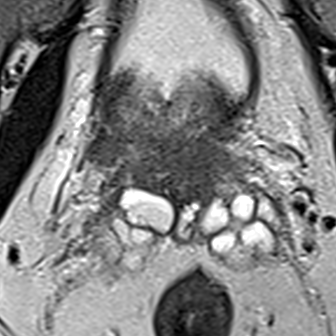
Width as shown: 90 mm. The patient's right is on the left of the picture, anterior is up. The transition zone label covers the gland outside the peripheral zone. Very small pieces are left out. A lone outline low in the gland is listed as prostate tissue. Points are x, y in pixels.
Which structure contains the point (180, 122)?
The transition zone.
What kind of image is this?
Axial T2-weighted MRI of the prostate.
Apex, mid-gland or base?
Base.